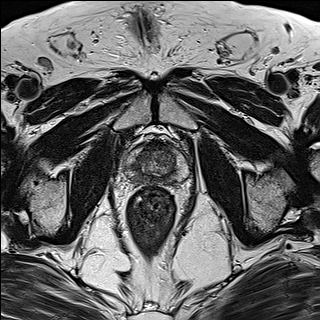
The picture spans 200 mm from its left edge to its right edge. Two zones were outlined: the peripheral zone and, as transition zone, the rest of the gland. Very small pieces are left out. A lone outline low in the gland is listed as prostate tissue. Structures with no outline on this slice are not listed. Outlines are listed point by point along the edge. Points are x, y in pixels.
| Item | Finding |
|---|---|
| Study | T2-weighted prostate MRI, transverse slice |
| Level | mid-gland |
| Peripheral zone (PZ) | outline 143,145 143,149 138,158 138,164 144,173 151,176 161,176 168,173 175,166 176,158 169,150 170,145 181,151 187,159 191,169 188,178 179,183 167,184 144,184 133,182 127,177 125,173 124,161 133,149 |
| Transition zone | outline 154,142 169,144 176,157 175,167 162,176 147,175 138,165 143,145 |
| Peripheral zone signal | hyperintense to the transition zone |